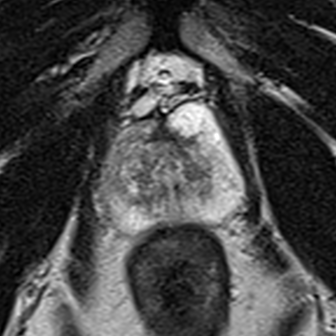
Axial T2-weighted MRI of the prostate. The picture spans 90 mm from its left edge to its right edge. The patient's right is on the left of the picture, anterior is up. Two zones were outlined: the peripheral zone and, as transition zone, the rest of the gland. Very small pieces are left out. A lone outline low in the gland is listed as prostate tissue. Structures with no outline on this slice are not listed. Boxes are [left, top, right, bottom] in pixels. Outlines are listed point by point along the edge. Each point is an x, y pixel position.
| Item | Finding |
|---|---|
| Peripheral zone (PZ) | outline 193,103 208,108 237,156 244,177 241,203 218,222 151,222 136,229 121,227 101,197 101,173 118,134 141,120 155,123 120,159 120,185 136,199 193,199 208,189 209,159 196,146 169,133 164,123 177,108 |
| Transition zone | box [118, 120, 211, 199] |
| Gland size | 38 x 34 mm (transverse x anteroposterior) |
| Transition zone share | about 40% of the gland's area |
| Peripheral zone signal | hyperintense to the transition zone |